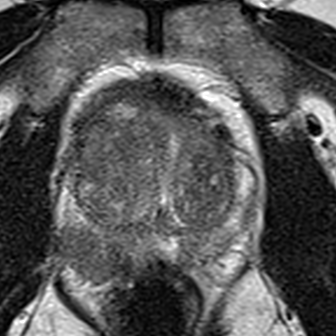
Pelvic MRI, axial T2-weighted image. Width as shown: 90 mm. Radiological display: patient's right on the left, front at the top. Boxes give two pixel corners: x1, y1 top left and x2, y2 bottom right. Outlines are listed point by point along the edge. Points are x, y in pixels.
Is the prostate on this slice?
Yes.
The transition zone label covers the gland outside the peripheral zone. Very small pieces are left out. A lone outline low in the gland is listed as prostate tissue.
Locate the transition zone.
(150, 155).
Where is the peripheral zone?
(103, 250).